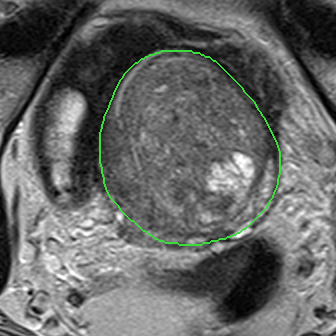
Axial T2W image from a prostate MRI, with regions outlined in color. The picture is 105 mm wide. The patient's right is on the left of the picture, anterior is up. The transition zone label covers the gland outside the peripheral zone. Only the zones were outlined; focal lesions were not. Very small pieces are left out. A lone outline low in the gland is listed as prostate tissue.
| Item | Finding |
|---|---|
| Green | transition zone |